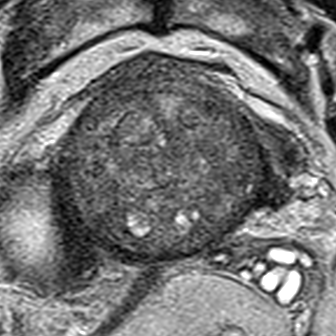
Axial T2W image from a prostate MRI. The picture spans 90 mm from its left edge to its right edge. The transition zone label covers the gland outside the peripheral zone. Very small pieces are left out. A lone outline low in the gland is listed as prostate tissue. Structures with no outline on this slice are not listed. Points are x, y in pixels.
- The transition zone is at (159, 169).